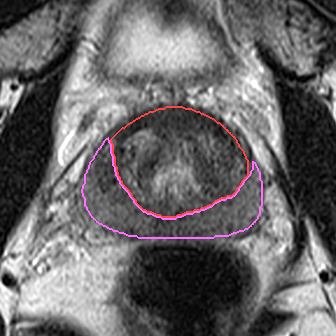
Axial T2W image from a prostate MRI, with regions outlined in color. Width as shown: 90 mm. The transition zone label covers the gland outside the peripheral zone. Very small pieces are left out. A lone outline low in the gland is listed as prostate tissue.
Outlined in magenta: the peripheral zone (PZ). Outlined in red: the transition zone (TZ).
The slice passes through the prostate at the mid-gland. The gland measures 49 mm transverse by 36 mm anteroposterior on this slice.